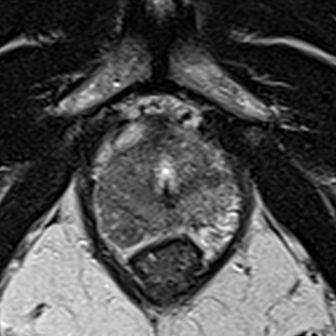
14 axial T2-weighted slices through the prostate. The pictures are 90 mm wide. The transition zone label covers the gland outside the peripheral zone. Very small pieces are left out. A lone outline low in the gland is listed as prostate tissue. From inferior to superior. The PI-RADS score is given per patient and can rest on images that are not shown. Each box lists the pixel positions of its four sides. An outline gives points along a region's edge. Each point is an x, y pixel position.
Picture 1, apex. The peripheral zone (PZ) is at outline (177, 133) (201, 138) (218, 153) (227, 173) (225, 205) (215, 219) (206, 224) (184, 223) (165, 227) (145, 243) (131, 248) (118, 247) (104, 231) (99, 190) (104, 183) (108, 162) (120, 150) (124, 150) (113, 174) (115, 189) (126, 203) (138, 210) (147, 213) (177, 213) (198, 205) (211, 190) (213, 172) (208, 160) (191, 143) (170, 137).
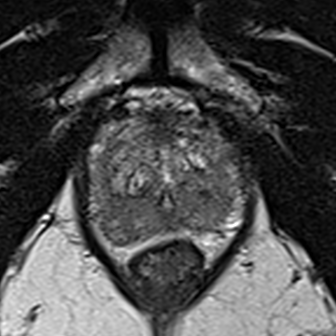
Picture 2, apex. Position of the peripheral zone (PZ): outline (209, 146) (222, 159) (234, 190) (232, 209) (212, 229) (168, 227) (131, 248) (116, 245) (97, 229) (94, 193) (99, 187) (99, 174) (106, 176) (113, 192) (124, 201) (140, 206) (191, 203) (205, 196) (216, 178) (216, 165).
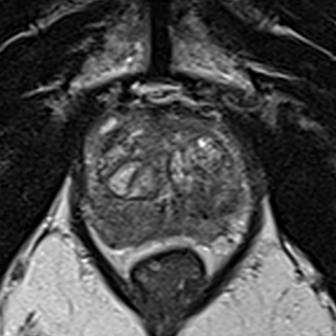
Picture 3, mid-gland. Peripheral zone (PZ): outline (96, 127) (104, 143) (99, 171) (108, 192) (117, 201) (165, 208) (195, 203) (216, 194) (237, 166) (236, 158) (220, 139) (218, 129) (222, 129) (239, 146) (248, 166) (246, 205) (234, 222) (211, 240) (159, 236) (145, 245) (116, 250) (99, 238) (87, 193) (87, 141).
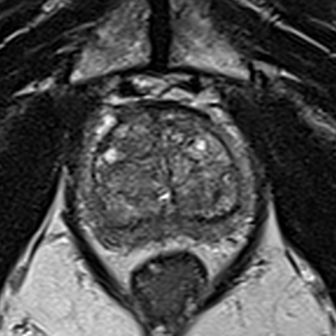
Picture 4, mid-gland. Position of the peripheral zone (PZ): outline (206, 117) (234, 134) (248, 152) (255, 171) (255, 196) (241, 222) (224, 236) (210, 241) (125, 245) (102, 236) (90, 222) (80, 195) (80, 153) (83, 145) (93, 143) (96, 146) (88, 156) (92, 165) (90, 179) (114, 226) (134, 229) (156, 217) (193, 217) (208, 222) (221, 222) (234, 214) (239, 192) (237, 163) (227, 144).
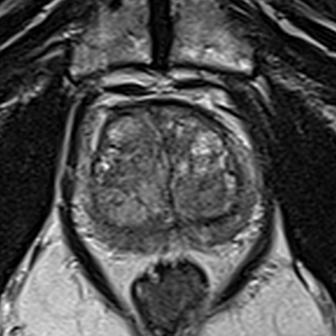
Picture 5, mid-gland. The peripheral zone (PZ) is at outline (232, 140) (245, 142) (253, 155) (258, 176) (255, 203) (236, 231) (199, 245) (183, 245) (168, 250) (130, 250) (106, 240) (92, 226) (78, 189) (81, 152) (91, 150) (90, 186) (99, 211) (119, 233) (139, 234) (156, 229) (219, 224) (234, 211) (241, 195) (241, 165).
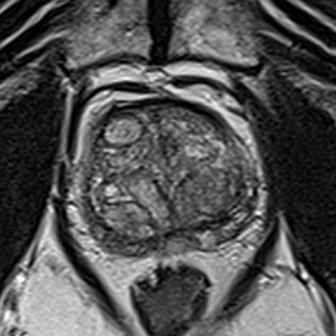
Picture 6. The transition zone is at box left=85, top=98, right=252, bottom=248.
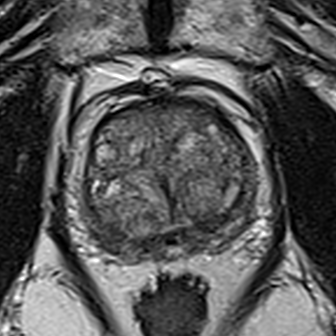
Picture 7. The transition zone is at box left=85, top=96, right=253, bottom=250.
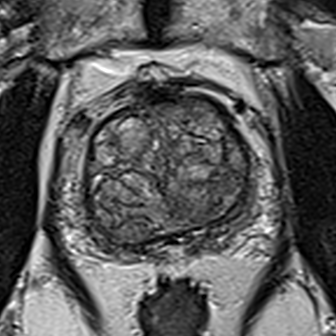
Picture 8. Transition zone: box left=87, top=91, right=251, bottom=248.
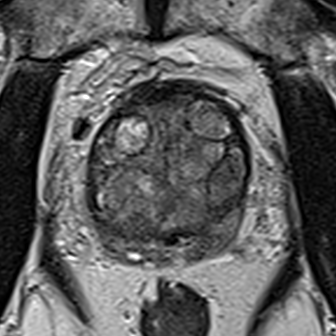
Picture 9. Position of the transition zone: box left=90, top=91, right=246, bottom=243.
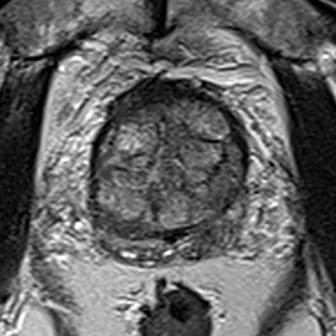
Picture 10. Transition zone: box left=92, top=91, right=244, bottom=238.
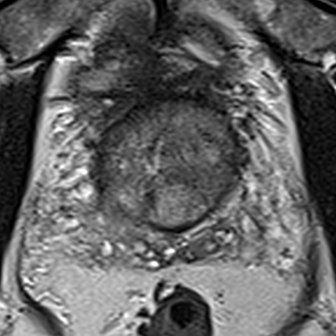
Picture 11, base. Position of the transition zone: box left=101, top=94, right=239, bottom=229.
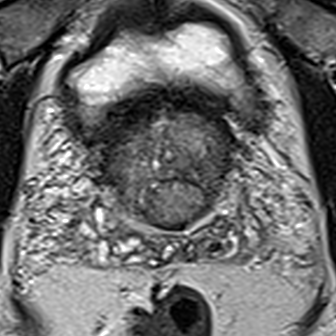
Picture 12, base. Transition zone: box left=111, top=98, right=230, bottom=224.
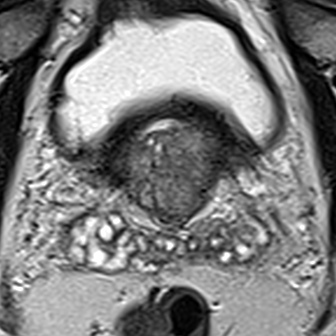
Picture 13, base. The transition zone is at box left=120, top=115, right=216, bottom=215.
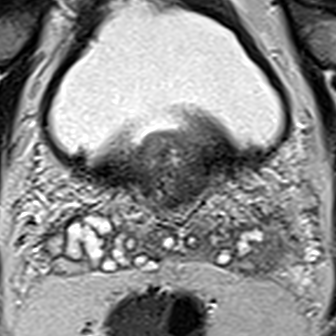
Picture 14, base. Position of the transition zone: box left=141, top=133, right=204, bottom=201.
Summary: At its widest the gland measures about 48 mm transverse by 40 mm anteroposterior. About 85% of the outlined gland is transition zone. PI-RADS category: 2, clinically significant cancer unlikely.